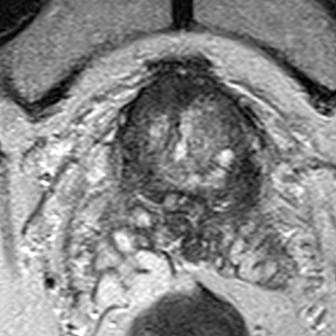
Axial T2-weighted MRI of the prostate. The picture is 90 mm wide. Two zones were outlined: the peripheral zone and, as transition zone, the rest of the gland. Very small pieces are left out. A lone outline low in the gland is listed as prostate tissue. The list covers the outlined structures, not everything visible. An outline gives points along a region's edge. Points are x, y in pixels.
- Position of the peripheral zone: outline 131,116 139,151 149,168 171,185 192,192 213,192 237,172 249,146 250,128 258,146 256,187 241,204 224,209 178,209 157,202 135,183 125,161 123,135.
- Position of the transition zone: outline 170,78 226,90 248,120 246,162 214,194 169,187 137,153 133,105.
- The gland measures 36 mm transverse by 34 mm anteroposterior on this slice.